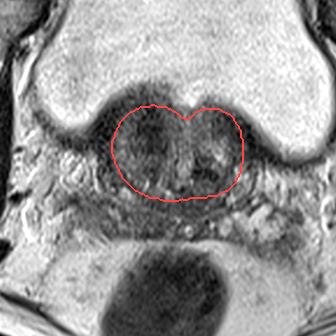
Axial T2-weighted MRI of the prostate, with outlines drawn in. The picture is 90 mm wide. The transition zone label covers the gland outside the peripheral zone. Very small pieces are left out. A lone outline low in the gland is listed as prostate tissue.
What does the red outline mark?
The transition zone.
The slice passes through the prostate at the base.